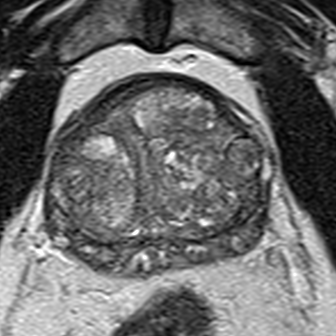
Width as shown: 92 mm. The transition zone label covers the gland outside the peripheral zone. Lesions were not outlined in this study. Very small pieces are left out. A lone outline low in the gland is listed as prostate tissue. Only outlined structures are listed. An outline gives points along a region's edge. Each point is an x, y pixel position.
{"study": "Axial T2W image from a prostate MRI", "level": "mid-gland", "peripheral zone": "outline 48,192 54,206 80,232 111,244 122,244 141,237 189,237 200,232 217,232 251,214 260,198 268,194 262,229 257,239 243,250 215,260 150,273 113,273 88,264 56,239 45,209", "transition zone": "outline 143,74 188,79 243,114 266,157 266,189 252,214 218,232 110,245 79,232 54,207 50,169 65,132 98,95", "transition zone share": "about 80% of the gland's area"}